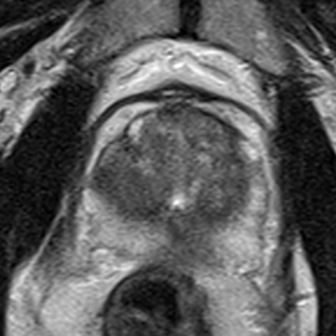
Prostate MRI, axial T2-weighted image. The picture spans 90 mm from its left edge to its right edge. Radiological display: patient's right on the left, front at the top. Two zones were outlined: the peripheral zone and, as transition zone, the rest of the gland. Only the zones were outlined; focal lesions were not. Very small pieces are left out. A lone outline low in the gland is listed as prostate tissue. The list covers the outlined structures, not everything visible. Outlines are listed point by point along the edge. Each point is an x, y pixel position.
- The slice passes through the prostate at the mid-gland.
- Peripheral zone (PZ): outline 239,133 257,150 269,204 269,232 256,261 245,266 185,256 125,261 106,254 94,242 87,212 89,192 107,205 151,224 179,221 211,231 235,216 248,194.
- Transition zone: outline 179,104 239,133 249,195 212,232 141,222 88,190 97,162 137,115.
- On this slice the prostate is 49 mm wide and 43 mm front to back.
- The transition zone makes up about 65% of the gland's cross-section.
- The peripheral zone has higher T2 signal than the transition zone.